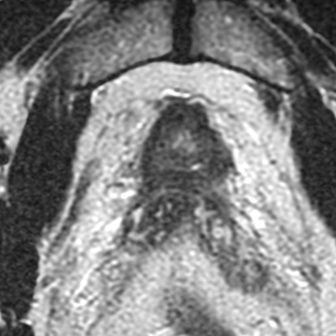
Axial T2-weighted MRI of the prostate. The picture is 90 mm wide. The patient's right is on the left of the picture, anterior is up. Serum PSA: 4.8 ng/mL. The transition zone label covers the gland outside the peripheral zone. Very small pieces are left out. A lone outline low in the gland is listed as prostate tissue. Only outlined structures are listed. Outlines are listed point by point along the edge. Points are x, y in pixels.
- Position of the transition zone: outline 176,110 195,113 215,139 215,162 197,180 169,179 152,159 153,133.